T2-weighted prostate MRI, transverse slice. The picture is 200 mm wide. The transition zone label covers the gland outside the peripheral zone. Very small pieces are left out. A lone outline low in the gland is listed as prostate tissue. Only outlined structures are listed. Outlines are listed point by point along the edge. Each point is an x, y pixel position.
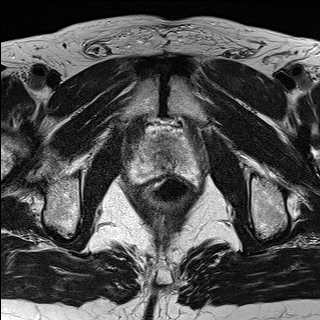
The slice passes through the prostate at the apex. The outlined prostate tissue is at outline 159,137 172,138 180,145 180,157 174,163 160,164 150,155 150,143.